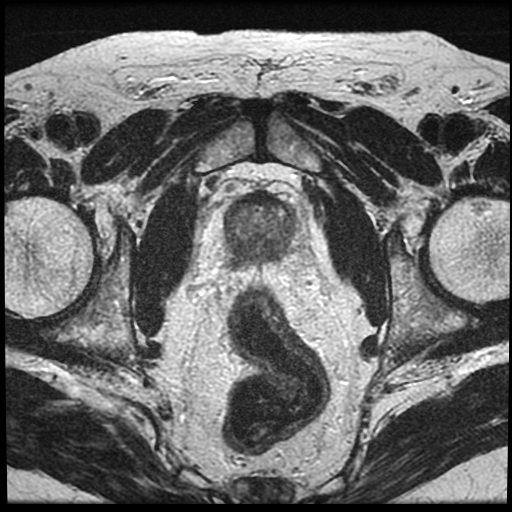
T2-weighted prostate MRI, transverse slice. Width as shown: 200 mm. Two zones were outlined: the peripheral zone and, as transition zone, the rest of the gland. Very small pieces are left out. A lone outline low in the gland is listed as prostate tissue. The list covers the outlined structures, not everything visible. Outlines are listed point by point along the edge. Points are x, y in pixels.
Transition zone: outline (253, 193) (277, 197) (292, 218) (287, 247) (267, 259) (239, 254) (227, 235) (229, 209).